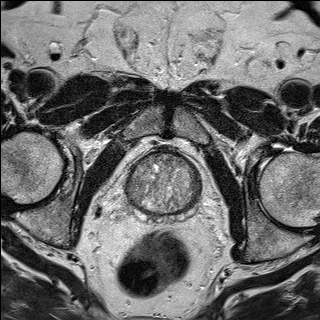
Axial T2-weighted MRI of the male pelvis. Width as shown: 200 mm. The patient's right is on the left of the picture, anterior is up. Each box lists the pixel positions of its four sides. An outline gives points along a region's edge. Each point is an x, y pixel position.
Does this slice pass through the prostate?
Yes.
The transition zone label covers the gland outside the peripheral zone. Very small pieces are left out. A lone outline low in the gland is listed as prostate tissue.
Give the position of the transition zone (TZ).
Outline (160, 150) (188, 159) (200, 180) (196, 204) (170, 215) (143, 211) (125, 193) (137, 163).